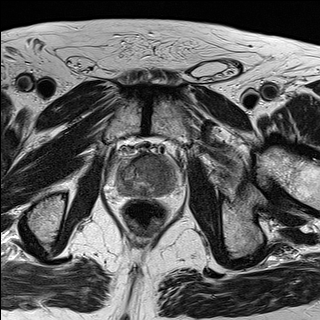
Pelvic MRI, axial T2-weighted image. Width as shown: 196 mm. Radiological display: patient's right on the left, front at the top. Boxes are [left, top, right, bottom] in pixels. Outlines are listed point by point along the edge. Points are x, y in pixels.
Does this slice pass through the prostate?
Yes.
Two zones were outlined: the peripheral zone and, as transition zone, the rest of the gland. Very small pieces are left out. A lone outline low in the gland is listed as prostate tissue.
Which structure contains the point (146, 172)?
The transition zone.
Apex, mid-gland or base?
Mid-gland.
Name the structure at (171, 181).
The peripheral zone.